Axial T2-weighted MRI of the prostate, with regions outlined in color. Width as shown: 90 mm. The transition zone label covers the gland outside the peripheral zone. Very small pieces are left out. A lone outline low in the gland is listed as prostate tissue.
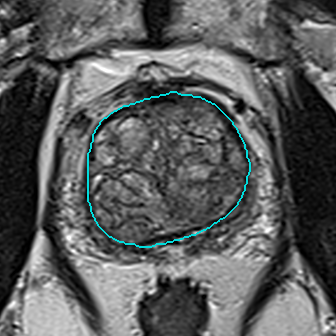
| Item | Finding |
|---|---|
| Cyan | transition zone (TZ) |